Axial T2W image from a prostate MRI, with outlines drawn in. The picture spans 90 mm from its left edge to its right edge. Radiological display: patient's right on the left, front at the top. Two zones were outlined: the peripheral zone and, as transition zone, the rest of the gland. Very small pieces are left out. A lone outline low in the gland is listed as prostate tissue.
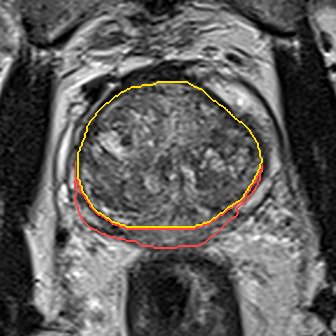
Outlined in red: the peripheral zone (PZ). Outlined in yellow: the transition zone.
This slice is at the mid-gland. The gland measures 51 mm transverse by 45 mm anteroposterior on this slice. About 85% of the gland's area here is transition zone.